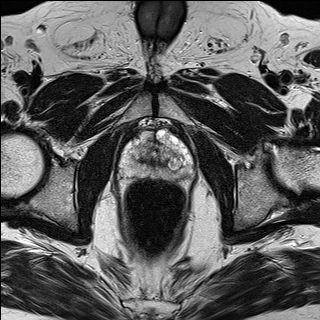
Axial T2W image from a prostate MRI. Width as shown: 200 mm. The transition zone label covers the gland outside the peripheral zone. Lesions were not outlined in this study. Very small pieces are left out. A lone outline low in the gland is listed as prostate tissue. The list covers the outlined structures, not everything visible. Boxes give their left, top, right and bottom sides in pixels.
- Peripheral zone: box left=118, top=129, right=194, bottom=180.
- Position of the transition zone: box left=137, top=140, right=176, bottom=167.
- The gland measures 48 mm transverse by 32 mm anteroposterior on this slice.
- The peripheral zone is hyperintense to the transition zone.